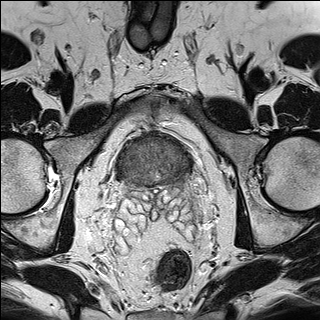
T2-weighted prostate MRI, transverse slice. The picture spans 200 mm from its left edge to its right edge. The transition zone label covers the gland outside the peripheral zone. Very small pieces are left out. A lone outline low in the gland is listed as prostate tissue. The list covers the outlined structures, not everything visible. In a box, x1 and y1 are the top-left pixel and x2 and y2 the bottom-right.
Level: base. Transition zone: box x1=119 y1=138 x2=188 y2=186.